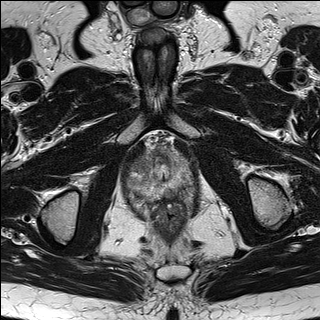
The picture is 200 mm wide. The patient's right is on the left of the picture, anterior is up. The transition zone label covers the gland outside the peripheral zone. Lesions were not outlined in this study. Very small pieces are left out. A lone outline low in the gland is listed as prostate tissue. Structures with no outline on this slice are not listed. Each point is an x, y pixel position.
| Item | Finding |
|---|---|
| Study | Prostate MRI, axial T2-weighted image |
| Level | apex |
| Peripheral zone (PZ) | (179, 180) |
| Transition zone (TZ) | (156, 167) |